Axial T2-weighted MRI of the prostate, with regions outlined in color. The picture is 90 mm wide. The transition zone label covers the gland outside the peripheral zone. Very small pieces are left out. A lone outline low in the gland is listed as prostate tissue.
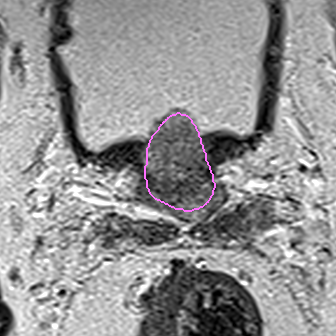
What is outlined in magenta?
The transition zone.